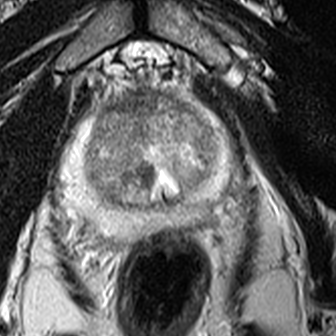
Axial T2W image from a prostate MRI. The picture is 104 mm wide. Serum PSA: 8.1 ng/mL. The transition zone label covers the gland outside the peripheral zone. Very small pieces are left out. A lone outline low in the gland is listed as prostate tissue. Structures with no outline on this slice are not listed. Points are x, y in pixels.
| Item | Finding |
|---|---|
| Peripheral zone | (203, 198) |
| Transition zone (TZ) | (150, 148) |
| Gland size | 54 x 46 mm (transverse x anteroposterior) |
| Transition zone share | about 60% of the gland's area |
| Peripheral zone signal | hyperintense to the transition zone |